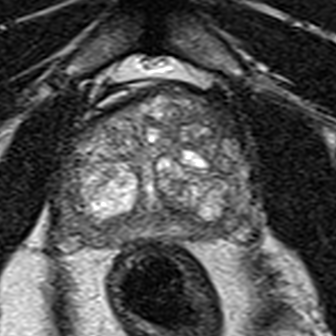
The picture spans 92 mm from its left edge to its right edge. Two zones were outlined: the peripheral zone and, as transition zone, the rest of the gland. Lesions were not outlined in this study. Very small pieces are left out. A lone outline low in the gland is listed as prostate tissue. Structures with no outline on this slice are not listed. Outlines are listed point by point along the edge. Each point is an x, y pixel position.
T2-weighted prostate MRI, transverse slice. Peripheral zone: outline 242,171 246,172 246,203 232,223 213,232 98,239 81,232 65,213 65,208 71,207 103,230 114,230 130,221 152,216 206,225 221,221 227,215 232,205 234,184. Transition zone (TZ): outline 161,87 199,94 231,124 244,155 233,206 207,226 153,217 102,231 62,200 67,150 94,119.